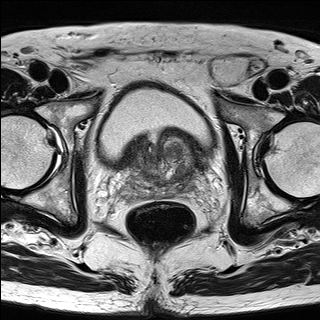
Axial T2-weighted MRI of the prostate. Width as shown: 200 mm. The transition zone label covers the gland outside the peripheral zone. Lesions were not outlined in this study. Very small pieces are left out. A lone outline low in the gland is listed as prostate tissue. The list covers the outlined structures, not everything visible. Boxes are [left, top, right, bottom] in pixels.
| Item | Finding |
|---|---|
| Level | base |
| Transition zone (TZ) | box [137, 137, 192, 183] |